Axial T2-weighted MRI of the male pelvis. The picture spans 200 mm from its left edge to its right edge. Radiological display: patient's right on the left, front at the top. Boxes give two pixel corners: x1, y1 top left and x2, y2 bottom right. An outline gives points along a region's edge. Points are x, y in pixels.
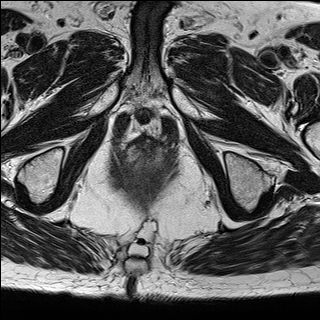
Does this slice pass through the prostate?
The prostate is not on this slice. The slice lies below the apex of the gland.